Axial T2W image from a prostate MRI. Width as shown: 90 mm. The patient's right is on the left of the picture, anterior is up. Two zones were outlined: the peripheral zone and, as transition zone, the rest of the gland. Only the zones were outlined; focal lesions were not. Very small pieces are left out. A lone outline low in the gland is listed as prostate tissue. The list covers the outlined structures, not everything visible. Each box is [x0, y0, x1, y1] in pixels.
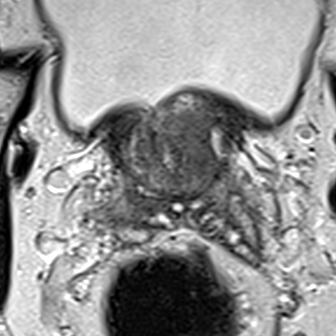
- The slice passes through the prostate at the base.
- The transition zone is at box [122, 96, 223, 196].